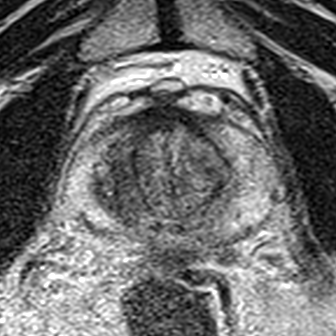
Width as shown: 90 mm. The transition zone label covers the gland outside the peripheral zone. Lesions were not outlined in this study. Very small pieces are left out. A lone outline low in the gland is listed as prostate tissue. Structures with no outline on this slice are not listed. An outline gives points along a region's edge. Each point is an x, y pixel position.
Prostate MRI, axial T2-weighted image. The slice passes through the prostate at the mid-gland. Position of the peripheral zone: outline 144,118 96,170 98,195 114,218 137,232 174,237 221,193 229,180 229,170 222,155 192,123 205,120 245,132 264,154 273,198 261,222 237,239 205,248 168,248 118,239 92,225 72,193 75,169 96,139 115,125. Position of the transition zone (TZ): outline 151,114 193,117 230,169 222,194 175,238 126,228 95,190 97,165. The peripheral zone has higher T2 signal than the transition zone.